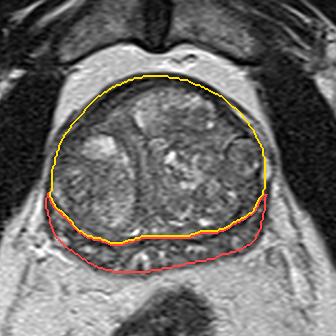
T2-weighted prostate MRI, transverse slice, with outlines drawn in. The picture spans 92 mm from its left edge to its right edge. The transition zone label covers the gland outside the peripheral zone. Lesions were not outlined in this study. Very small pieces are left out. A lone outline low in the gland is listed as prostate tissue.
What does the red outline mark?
The peripheral zone (PZ).
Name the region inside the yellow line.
The transition zone (TZ).
The slice passes through the prostate at the mid-gland. About 80% of the gland's area here is transition zone.